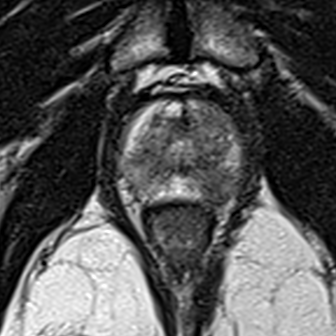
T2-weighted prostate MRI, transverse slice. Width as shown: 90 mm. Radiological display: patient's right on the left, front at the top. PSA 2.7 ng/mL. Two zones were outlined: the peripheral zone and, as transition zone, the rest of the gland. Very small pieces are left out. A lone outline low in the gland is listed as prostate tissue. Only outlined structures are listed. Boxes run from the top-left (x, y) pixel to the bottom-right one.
{"peripheral zone (PZ)": "box (128, 95) to (243, 202)", "transition zone (TZ)": "box (152, 123) to (215, 165)", "transition zone share": "about 20% of the gland's area"}